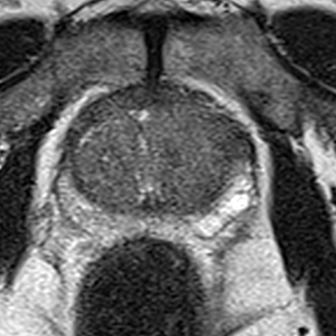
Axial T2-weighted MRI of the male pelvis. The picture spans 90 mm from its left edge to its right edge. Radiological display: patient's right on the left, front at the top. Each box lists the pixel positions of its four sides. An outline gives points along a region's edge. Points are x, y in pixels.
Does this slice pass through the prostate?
Yes.
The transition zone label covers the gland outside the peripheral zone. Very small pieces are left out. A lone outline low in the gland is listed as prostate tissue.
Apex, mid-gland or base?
Mid-gland.
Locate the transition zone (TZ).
Box left=66, top=85, right=250, bottom=213.
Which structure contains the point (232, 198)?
The peripheral zone (PZ).